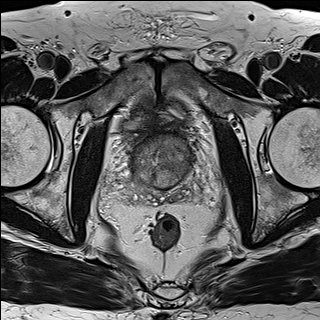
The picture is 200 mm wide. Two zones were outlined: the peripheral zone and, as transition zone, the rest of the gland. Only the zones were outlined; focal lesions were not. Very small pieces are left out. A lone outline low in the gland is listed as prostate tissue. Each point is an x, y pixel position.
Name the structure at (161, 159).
The transition zone (TZ).
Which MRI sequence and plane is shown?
Axial T2W image from a prostate MRI.